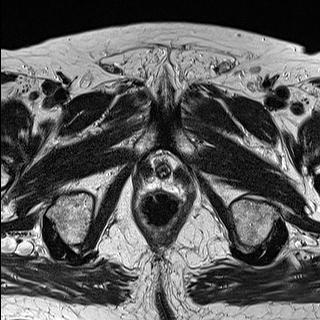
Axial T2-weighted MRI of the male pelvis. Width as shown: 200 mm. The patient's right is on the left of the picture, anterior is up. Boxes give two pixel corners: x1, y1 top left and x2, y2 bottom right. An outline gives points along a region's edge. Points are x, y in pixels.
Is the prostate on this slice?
This slice does not pass through the prostate. The slice lies below the apex of the gland.